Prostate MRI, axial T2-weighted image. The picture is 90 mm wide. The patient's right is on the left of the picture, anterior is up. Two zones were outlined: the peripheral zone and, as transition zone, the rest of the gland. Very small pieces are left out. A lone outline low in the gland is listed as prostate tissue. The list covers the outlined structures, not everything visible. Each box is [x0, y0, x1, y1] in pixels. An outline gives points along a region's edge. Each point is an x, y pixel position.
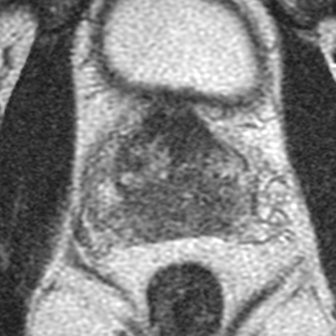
Findings: This slice is at the base. Position of the peripheral zone (PZ): outline 137,118 140,127 113,165 113,176 130,202 160,213 185,213 202,206 225,181 225,146 244,160 250,176 247,226 240,231 132,243 113,243 95,234 83,212 86,156 102,137. Transition zone (TZ): box [113, 108, 226, 213]. The gland measures 45 mm transverse by 36 mm anteroposterior on this slice. The transition zone makes up about 50% of the gland's cross-section.